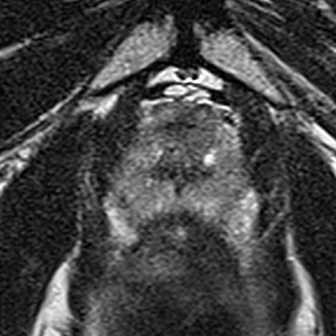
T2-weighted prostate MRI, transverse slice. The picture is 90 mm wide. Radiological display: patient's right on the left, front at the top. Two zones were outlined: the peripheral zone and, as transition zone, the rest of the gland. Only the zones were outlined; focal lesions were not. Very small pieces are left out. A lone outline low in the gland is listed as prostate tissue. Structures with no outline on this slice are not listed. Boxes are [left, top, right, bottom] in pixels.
{"level": "apex", "outlined prostate tissue": "box [118, 122, 239, 216]"}